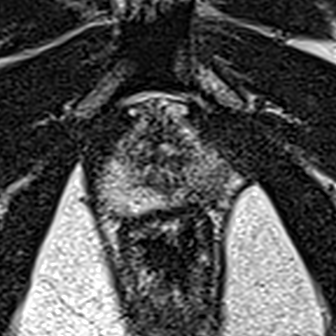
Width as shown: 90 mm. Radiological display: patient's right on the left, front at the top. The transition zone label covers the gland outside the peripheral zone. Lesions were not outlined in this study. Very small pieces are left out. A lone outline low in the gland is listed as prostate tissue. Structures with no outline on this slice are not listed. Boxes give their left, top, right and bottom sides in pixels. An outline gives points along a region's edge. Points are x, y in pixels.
Axial T2-weighted MRI of the prostate. Level: apex. Position of the peripheral zone (PZ): outline (181, 123) (199, 131) (222, 159) (222, 192) (214, 200) (195, 205) (137, 214) (111, 212) (103, 200) (103, 175) (115, 154) (161, 191) (171, 191) (184, 178) (189, 157). Position of the transition zone: box left=121, top=118, right=189, bottom=191. The transition zone makes up about 40% of the gland's cross-section. The peripheral zone is hyperintense to the transition zone.